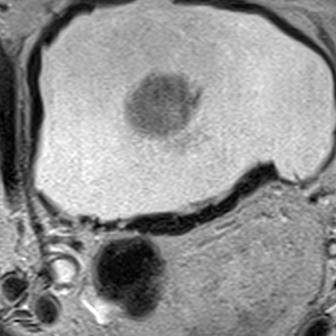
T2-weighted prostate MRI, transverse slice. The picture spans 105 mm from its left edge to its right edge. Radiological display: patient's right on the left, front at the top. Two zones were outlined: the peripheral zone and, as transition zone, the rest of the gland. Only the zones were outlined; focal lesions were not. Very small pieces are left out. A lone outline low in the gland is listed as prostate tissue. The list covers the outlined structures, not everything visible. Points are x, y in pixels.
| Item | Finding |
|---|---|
| Level | base |
| Transition zone (TZ) | (160, 104) |